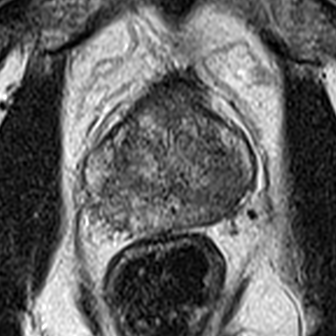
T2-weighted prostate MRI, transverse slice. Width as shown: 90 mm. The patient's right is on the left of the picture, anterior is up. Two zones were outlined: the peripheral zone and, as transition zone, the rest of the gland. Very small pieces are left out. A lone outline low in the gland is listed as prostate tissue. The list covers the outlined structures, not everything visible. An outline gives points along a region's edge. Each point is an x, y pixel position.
{"transition zone": "outline 169,88 200,93 236,124 250,148 252,180 236,204 199,221 122,221 92,194 94,158 134,107"}